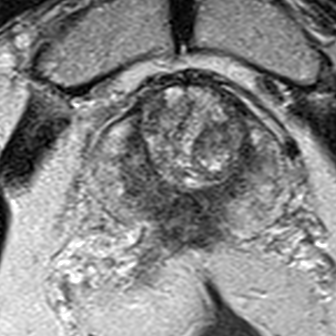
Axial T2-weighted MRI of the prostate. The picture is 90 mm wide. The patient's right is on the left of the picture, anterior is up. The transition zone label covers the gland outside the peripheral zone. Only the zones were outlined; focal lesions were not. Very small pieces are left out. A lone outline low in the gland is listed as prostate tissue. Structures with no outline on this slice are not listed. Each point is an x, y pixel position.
- Level: mid-gland.
- The peripheral zone (PZ) is at (124, 184).
- Position of the transition zone (TZ): (193, 138).
- On this slice the prostate is 52 mm wide and 41 mm front to back.